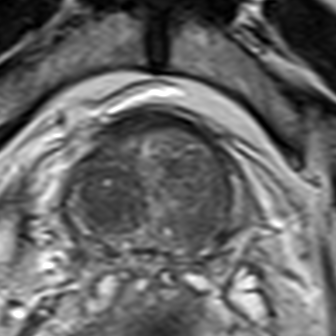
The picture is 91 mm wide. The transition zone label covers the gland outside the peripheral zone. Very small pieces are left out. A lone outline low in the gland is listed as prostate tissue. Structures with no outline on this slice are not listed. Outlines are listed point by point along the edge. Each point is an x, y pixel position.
- T2-weighted prostate MRI, transverse slice.
- The transition zone (TZ) is at outline 142,125 190,129 230,175 230,225 198,257 108,260 72,234 61,201 79,162.